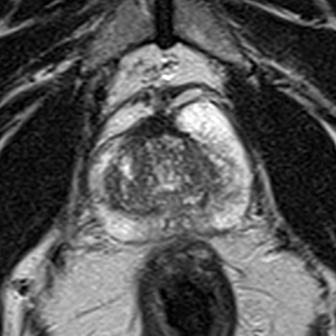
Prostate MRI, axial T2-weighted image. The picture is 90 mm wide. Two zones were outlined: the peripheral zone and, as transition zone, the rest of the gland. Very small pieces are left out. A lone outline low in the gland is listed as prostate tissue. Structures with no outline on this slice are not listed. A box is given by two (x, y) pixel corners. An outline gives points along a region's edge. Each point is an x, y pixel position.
This slice is at the mid-gland. Peripheral zone: outline (193, 101) (208, 101) (218, 109) (248, 157) (252, 175) (246, 210) (234, 222) (207, 232) (167, 236) (145, 243) (127, 243) (113, 238) (94, 211) (90, 171) (97, 155) (114, 136) (124, 134) (108, 165) (108, 182) (111, 198) (119, 208) (134, 213) (160, 213) (198, 206) (211, 195) (213, 163) (208, 153) (177, 129) (174, 122) (177, 112). Position of the transition zone (TZ): box (108, 129)-(213, 213). The peripheral zone is hyperintense to the transition zone.